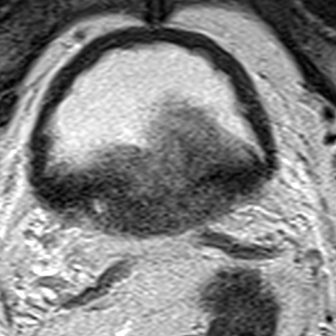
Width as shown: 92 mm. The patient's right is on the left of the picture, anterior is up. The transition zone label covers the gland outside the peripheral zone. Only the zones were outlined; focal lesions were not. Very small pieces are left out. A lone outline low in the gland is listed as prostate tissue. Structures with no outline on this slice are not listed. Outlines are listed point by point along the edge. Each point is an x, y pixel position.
Prostate MRI, axial T2-weighted image. Level: base. Position of the transition zone (TZ): outline (173, 111) (215, 132) (225, 174) (202, 213) (154, 227) (109, 203) (102, 167) (115, 147) (146, 138).